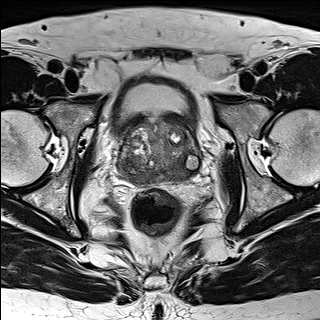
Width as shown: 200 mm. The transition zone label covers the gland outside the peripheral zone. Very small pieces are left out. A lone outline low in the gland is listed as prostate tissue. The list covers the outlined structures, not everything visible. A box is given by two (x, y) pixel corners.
{"study": "Axial T2-weighted MRI of the prostate", "transition zone": "box (118, 123)-(198, 184)"}